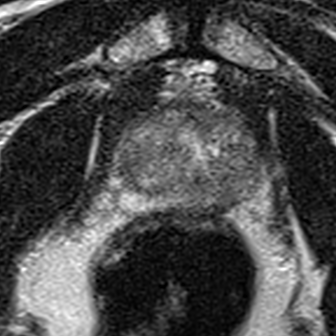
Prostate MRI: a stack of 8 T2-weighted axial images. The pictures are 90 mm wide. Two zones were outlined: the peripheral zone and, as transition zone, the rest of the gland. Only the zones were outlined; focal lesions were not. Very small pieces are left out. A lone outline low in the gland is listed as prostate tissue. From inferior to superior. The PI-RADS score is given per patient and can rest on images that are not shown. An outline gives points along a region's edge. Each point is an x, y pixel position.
Picture 1, apex. Outlined prostate tissue: outline (167, 102) (224, 106) (255, 129) (261, 186) (245, 201) (171, 211) (120, 192) (120, 140) (147, 108).
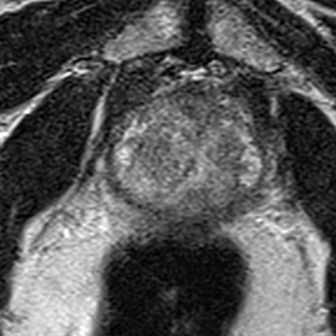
Picture 2, apex. Position of the peripheral zone (PZ): outline (111, 148) (112, 168) (117, 182) (130, 195) (177, 219) (211, 222) (204, 226) (165, 226) (120, 219) (105, 197) (98, 173) (101, 158).
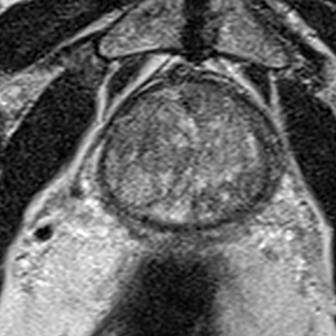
Picture 3, mid-gland. Peripheral zone (PZ): outline (103, 181) (128, 214) (155, 230) (209, 228) (248, 214) (274, 192) (275, 198) (243, 230) (221, 242) (164, 244) (134, 233) (112, 211) (105, 199).
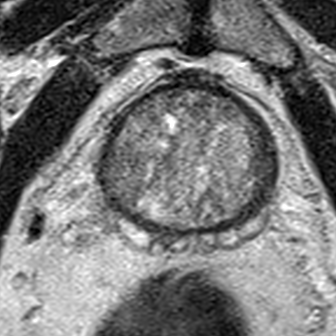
Picture 4. The transition zone (TZ) is at outline (183, 81) (242, 103) (273, 152) (273, 190) (256, 212) (223, 228) (153, 228) (114, 206) (99, 181) (128, 113).
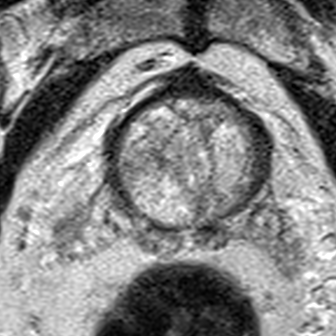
Picture 5, mid-gland. Position of the peripheral zone (PZ): outline (256, 176) (257, 190) (245, 221) (231, 239) (217, 249) (184, 249) (176, 254) (160, 254) (144, 247) (133, 234) (122, 192) (140, 214) (159, 226) (197, 230) (222, 219) (236, 207) (250, 191).
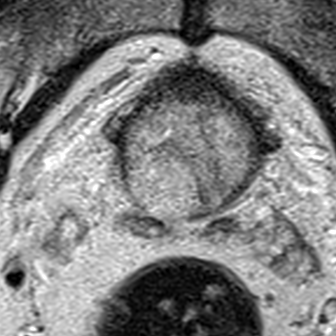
Picture 6. The transition zone (TZ) is at outline (188, 86) (207, 86) (246, 111) (263, 137) (264, 162) (214, 213) (158, 221) (125, 183) (117, 134) (144, 99).
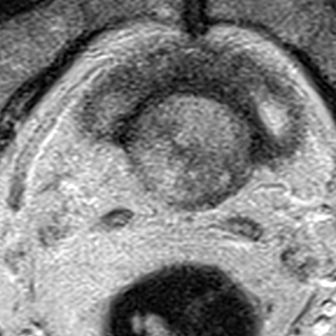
Picture 7, base. Transition zone (TZ): outline (176, 89) (228, 101) (251, 119) (258, 140) (248, 181) (214, 208) (167, 206) (128, 156) (125, 131) (137, 109).
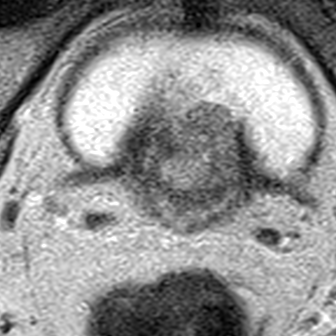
Picture 8, base. The transition zone (TZ) is at outline (206, 103) (224, 108) (248, 151) (249, 188) (229, 217) (176, 229) (146, 208) (139, 155) (164, 120).
{"gland": "48 x 44 mm (transverse x anteroposterior) on picture 3", "PI-RADS": "3 (equivocal for clinically significant cancer)"}